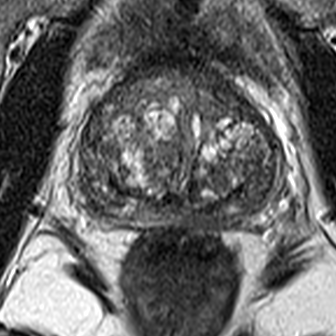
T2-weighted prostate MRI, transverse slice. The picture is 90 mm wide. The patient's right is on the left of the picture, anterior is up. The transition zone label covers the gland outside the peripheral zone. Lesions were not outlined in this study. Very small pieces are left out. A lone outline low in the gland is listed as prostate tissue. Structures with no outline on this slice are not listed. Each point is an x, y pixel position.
The slice passes through the prostate at the mid-gland. Peripheral zone: (146, 214). Position of the transition zone: (169, 136). The gland measures 52 mm transverse by 43 mm anteroposterior on this slice.